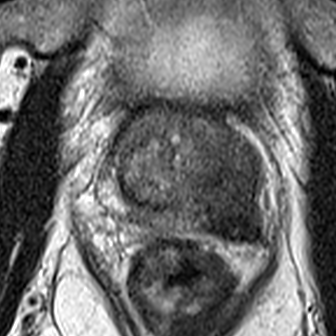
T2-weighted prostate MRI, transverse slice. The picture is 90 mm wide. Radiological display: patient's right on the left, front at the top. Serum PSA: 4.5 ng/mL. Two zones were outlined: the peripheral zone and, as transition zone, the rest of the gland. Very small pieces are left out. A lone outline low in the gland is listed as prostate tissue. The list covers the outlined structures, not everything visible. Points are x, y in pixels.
Peripheral zone: (230, 211). Transition zone: (170, 161). The transition zone makes up about 55% of the gland's cross-section.